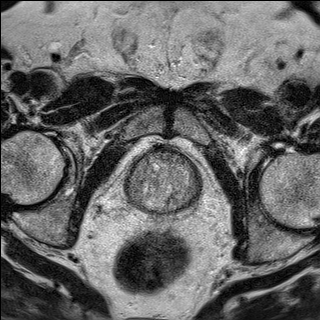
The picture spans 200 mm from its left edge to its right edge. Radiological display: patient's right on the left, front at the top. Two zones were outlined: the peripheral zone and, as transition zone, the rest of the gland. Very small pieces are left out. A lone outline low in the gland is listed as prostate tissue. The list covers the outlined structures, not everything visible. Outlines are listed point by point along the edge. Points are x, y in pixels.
{"study": "Prostate MRI, axial T2-weighted image", "transition zone": "outline 156,149 182,154 193,165 200,183 197,196 186,207 173,212 142,210 131,200 127,186 135,163"}